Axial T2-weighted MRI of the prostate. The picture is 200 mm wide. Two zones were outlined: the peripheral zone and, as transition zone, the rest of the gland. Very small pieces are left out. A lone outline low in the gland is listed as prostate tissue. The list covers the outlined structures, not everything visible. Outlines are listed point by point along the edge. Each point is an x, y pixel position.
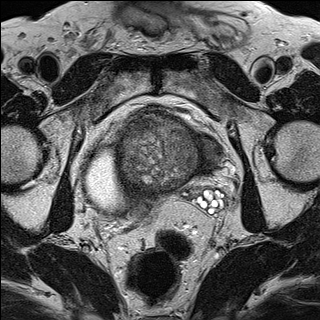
- Level: base.
- Transition zone: outline (150, 122) (180, 126) (196, 147) (197, 163) (190, 176) (181, 185) (165, 192) (149, 192) (134, 185) (121, 165) (121, 147) (127, 137).